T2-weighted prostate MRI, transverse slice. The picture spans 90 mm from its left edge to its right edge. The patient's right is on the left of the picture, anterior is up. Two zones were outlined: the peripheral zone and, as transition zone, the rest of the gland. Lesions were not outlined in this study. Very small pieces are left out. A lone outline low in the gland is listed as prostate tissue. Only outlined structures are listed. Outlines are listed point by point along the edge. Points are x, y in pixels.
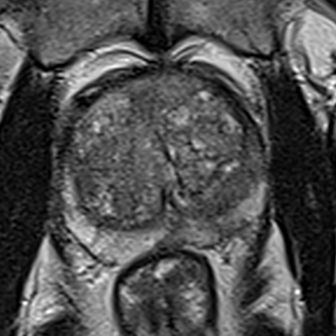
{"peripheral zone (PZ)": "outline 250,122 263,155 263,196 251,220 225,243 212,248 176,245 145,262 123,262 96,252 70,229 63,212 65,153 71,141 77,195 86,214 104,229 136,231 170,217 215,215 237,205 247,194 256,167", "transition zone (TZ)": "outline 152,67 197,72 238,100 257,143 255,179 222,214 110,232 78,203 73,135 97,95", "gland size": "54 x 52 mm (transverse x anteroposterior)", "transition zone share": "about 75% of the gland's area"}